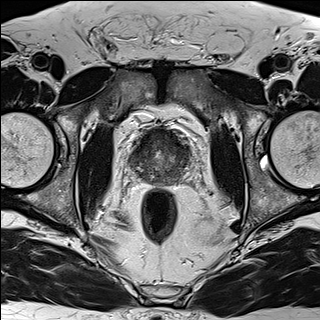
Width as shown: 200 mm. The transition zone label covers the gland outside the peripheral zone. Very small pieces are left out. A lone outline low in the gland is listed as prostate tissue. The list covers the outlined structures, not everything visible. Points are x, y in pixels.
Findings: T2-weighted prostate MRI, transverse slice. The peripheral zone (PZ) is at (181, 138). The transition zone is at (160, 158). The gland measures 39 mm transverse by 36 mm anteroposterior on this slice. The transition zone makes up about 75% of the gland's cross-section.